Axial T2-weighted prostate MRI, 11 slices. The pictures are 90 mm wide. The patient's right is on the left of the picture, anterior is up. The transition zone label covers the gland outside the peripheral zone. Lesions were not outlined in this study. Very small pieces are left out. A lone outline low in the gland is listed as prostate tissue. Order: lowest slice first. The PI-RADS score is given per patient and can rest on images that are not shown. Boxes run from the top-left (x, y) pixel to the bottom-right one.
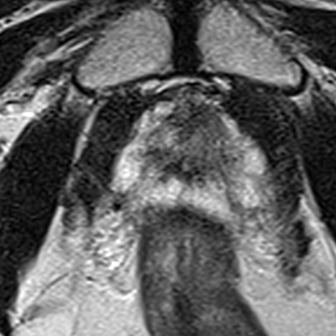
Picture 1, apex. The transition zone is at box (155, 113) to (221, 167).
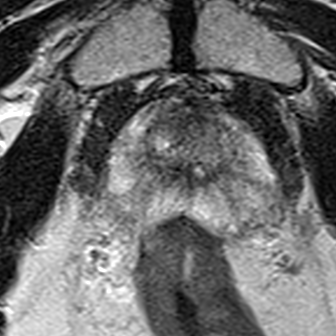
Picture 2, apex. Transition zone: box (148, 111) to (230, 176).
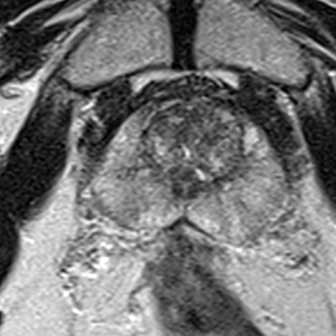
Picture 3, mid-gland. Transition zone: box (141, 99) to (242, 183).
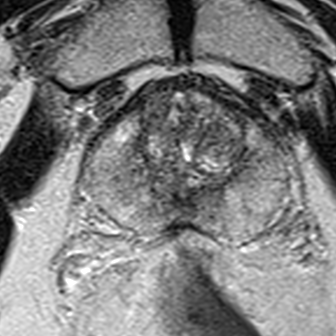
Picture 4, mid-gland. The transition zone is at box (137, 92) to (246, 188).
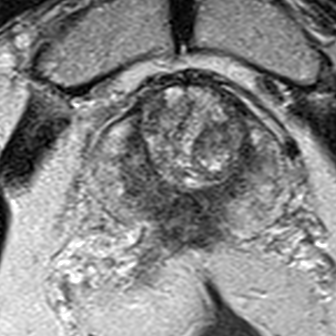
Picture 5, mid-gland. Transition zone: box (137, 85) to (249, 190).
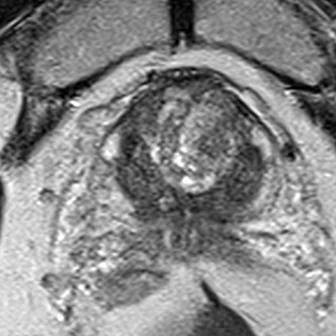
Picture 6, mid-gland. Transition zone: box (134, 80) to (249, 192).
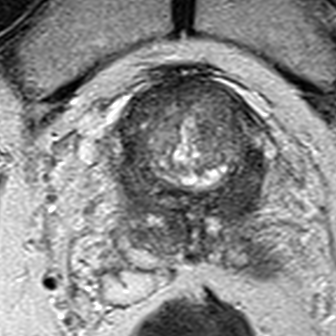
Picture 7, mid-gland. The transition zone is at box (132, 80) to (249, 192).
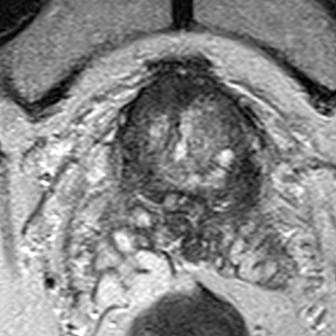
Picture 8, mid-gland. The transition zone is at box (132, 80) to (249, 192).
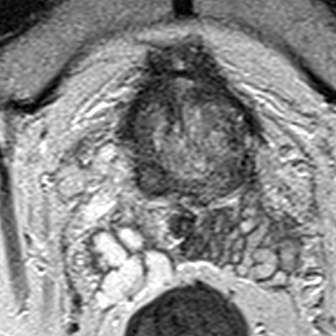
Picture 9, base. Position of the transition zone: box (137, 78) to (246, 185).
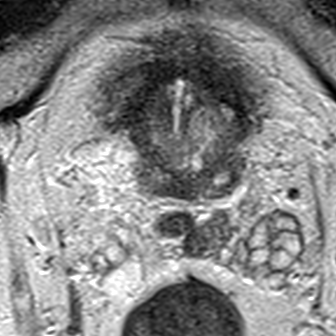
Picture 10, base. The transition zone is at box (144, 80) to (235, 174).
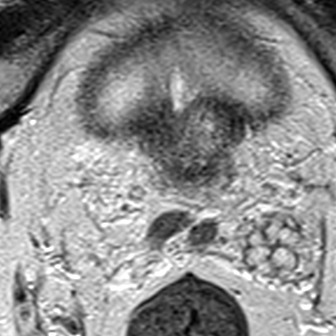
Picture 11, base. The transition zone is at box (174, 101) to (228, 153).
Largest cross-section: about 52 x 41 mm (transverse x anteroposterior). The transition zone accounts for about 45% of the outlined gland volume. PI-RADS category: 3, equivocal for clinically significant cancer.